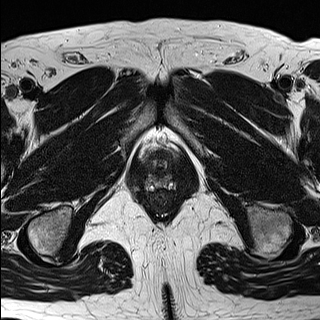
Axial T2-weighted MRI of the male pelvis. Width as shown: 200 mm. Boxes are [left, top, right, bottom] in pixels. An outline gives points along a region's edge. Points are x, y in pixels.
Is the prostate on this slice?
No. The slice is inferior to the prostate apex.